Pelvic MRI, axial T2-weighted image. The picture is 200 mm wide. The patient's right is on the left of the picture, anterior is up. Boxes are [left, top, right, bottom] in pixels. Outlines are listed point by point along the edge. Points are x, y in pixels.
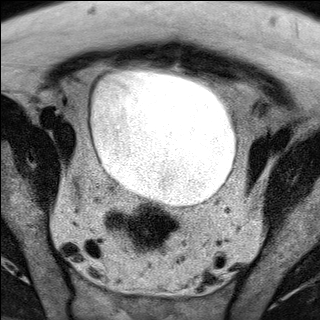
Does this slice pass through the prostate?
No. The slice lies above the base of the gland.